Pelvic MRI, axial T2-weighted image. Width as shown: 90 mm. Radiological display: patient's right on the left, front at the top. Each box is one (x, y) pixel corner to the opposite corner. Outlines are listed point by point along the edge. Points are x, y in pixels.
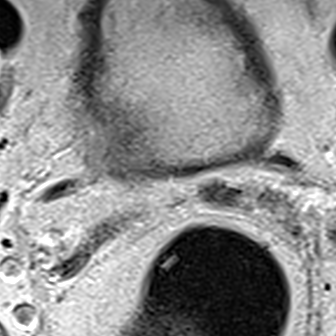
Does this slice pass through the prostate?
The prostate is not on this slice. The slice lies above the base of the gland.